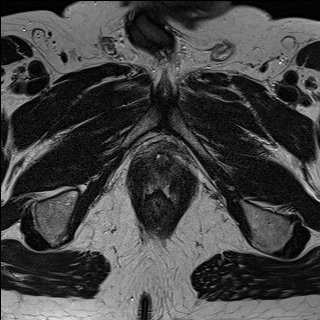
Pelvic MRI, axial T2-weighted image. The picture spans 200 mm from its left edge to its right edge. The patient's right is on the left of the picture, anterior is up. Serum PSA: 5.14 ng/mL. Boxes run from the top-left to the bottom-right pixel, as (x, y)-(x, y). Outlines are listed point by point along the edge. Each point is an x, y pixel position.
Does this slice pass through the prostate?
No. The slice lies below the apex of the gland.